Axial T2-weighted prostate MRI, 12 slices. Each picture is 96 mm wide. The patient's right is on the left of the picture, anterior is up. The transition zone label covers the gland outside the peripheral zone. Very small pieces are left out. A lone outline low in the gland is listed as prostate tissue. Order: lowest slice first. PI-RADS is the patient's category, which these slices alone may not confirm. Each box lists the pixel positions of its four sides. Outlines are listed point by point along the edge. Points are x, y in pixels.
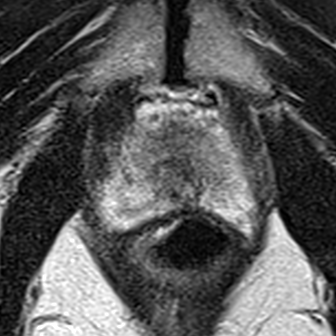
Picture 1, apex. The outlined prostate tissue is at box left=144, top=127, right=214, bottom=189.
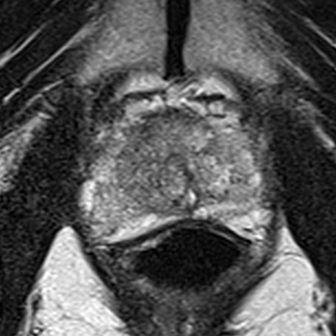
Picture 2, apex. The peripheral zone (PZ) is at outline (191, 115) (199, 115) (207, 119) (227, 137) (236, 153) (236, 179) (231, 189) (214, 206) (204, 211) (158, 211) (133, 198) (122, 184) (122, 147) (132, 132) (123, 156) (123, 169) (133, 188) (148, 198) (163, 204) (175, 207) (183, 207) (189, 204) (201, 202) (215, 195) (227, 183) (231, 166) (225, 145) (220, 137) (209, 126) (203, 123) (200, 119).
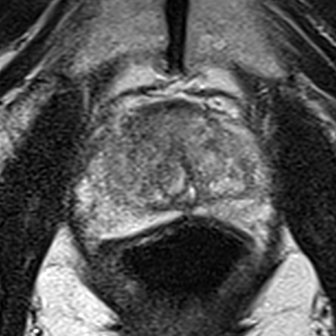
Picture 3, apex. Position of the peripheral zone (PZ): outline (142, 108) (151, 108) (128, 123) (115, 147) (117, 176) (124, 188) (135, 198) (170, 209) (187, 209) (225, 198) (240, 185) (242, 166) (236, 145) (224, 130) (200, 110) (213, 110) (227, 117) (249, 139) (253, 150) (251, 189) (229, 204) (181, 215) (142, 213) (118, 202) (111, 202) (102, 195) (95, 181) (93, 161) (100, 143) (104, 143) (133, 112).
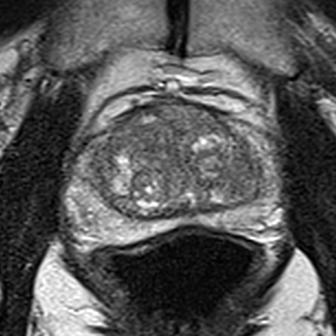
Picture 4, mid-gland. Peripheral zone (PZ): outline (121, 111) (129, 115) (95, 156) (100, 192) (119, 211) (162, 217) (186, 211) (221, 211) (251, 200) (260, 187) (260, 166) (240, 137) (215, 117) (217, 112) (266, 130) (280, 144) (282, 193) (275, 208) (251, 228) (181, 228) (152, 239) (117, 239) (98, 233) (71, 203) (71, 172) (76, 158).
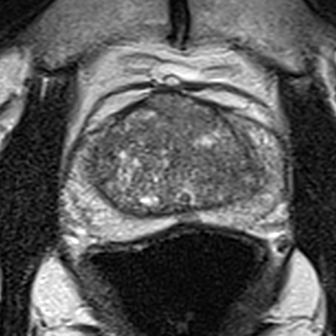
Picture 5, mid-gland. Position of the peripheral zone (PZ): outline (219, 110) (273, 132) (284, 145) (286, 197) (269, 217) (240, 226) (185, 222) (126, 242) (104, 242) (84, 225) (69, 195) (69, 159) (102, 121) (121, 112) (125, 116) (104, 138) (93, 162) (98, 188) (116, 206) (136, 215) (171, 215) (238, 198) (256, 174) (247, 151).
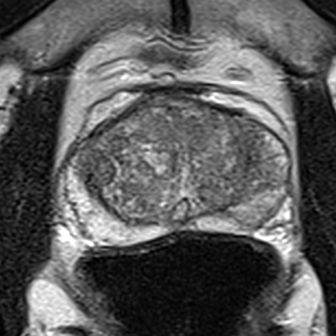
Picture 6, mid-gland. Peripheral zone (PZ): outline (241, 112) (262, 121) (289, 152) (289, 182) (284, 199) (265, 221) (251, 228) (194, 228) (144, 237) (135, 242) (108, 242) (85, 235) (80, 217) (65, 191) (65, 172) (74, 149) (104, 121) (113, 119) (115, 125) (102, 135) (91, 155) (89, 188) (93, 196) (128, 222) (179, 224) (198, 215) (225, 209) (258, 180) (264, 164) (262, 146) (252, 132) (232, 117).
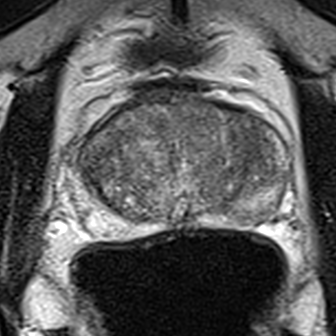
Picture 7, mid-gland. Peripheral zone (PZ): outline (243, 112) (250, 112) (266, 121) (282, 137) (286, 147) (284, 191) (264, 220) (253, 226) (174, 228) (145, 237) (94, 235) (84, 228) (73, 209) (65, 182) (69, 150) (83, 134) (90, 138) (82, 158) (84, 175) (113, 209) (133, 220) (143, 220) (154, 215) (180, 217) (236, 198) (259, 182) (266, 173) (271, 163) (269, 145) (254, 125) (237, 115).
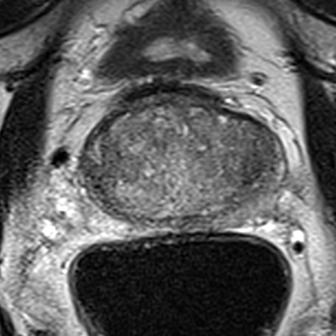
Picture 8, mid-gland. Peripheral zone (PZ): outline (265, 126) (277, 136) (282, 146) (280, 181) (273, 195) (253, 213) (222, 224) (162, 226) (131, 222) (109, 213) (89, 193) (84, 180) (84, 149) (89, 146) (89, 170) (102, 192) (116, 204) (136, 213) (152, 215) (182, 215) (207, 209) (244, 195) (266, 175) (273, 161) (273, 146) (264, 132).
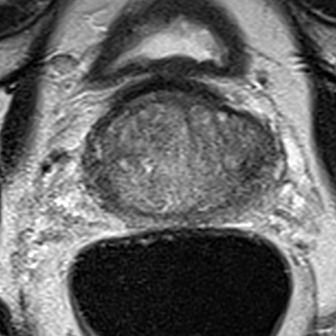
Picture 9, base. Position of the peripheral zone (PZ): outline (119, 104) (117, 116) (100, 135) (95, 154) (100, 172) (113, 190) (138, 206) (156, 211) (200, 209) (226, 202) (247, 189) (269, 163) (269, 143) (264, 133) (250, 119) (253, 117) (262, 119) (275, 132) (282, 146) (282, 177) (264, 198) (248, 209) (213, 222) (126, 220) (113, 213) (89, 189) (84, 176) (84, 138) (87, 132).
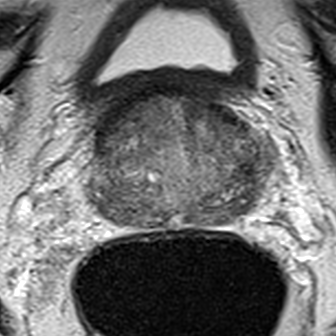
Picture 10, base. The peripheral zone (PZ) is at outline (241, 119) (251, 121) (266, 136) (271, 146) (271, 175) (262, 197) (229, 224) (135, 226) (116, 222) (95, 203) (82, 177) (82, 146) (93, 132) (106, 126) (102, 138) (106, 162) (130, 193) (156, 204) (199, 204) (227, 198) (245, 187) (260, 165) (260, 147).
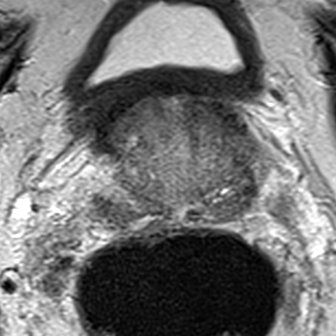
Picture 11, base. Transition zone: box left=115, top=94, right=253, bottom=200.
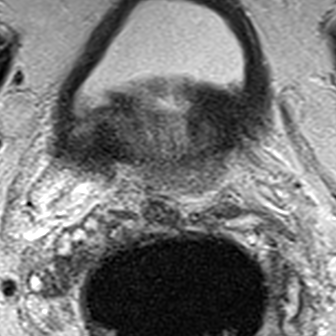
Picture 12, base. Transition zone: box left=133, top=103, right=227, bottom=189.
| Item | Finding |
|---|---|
| Gland | 64 x 41 mm (transverse x anteroposterior) at its widest |
| Transition zone | about 75% of the outlined gland |
| PI-RADS | 2 (clinically significant cancer unlikely) |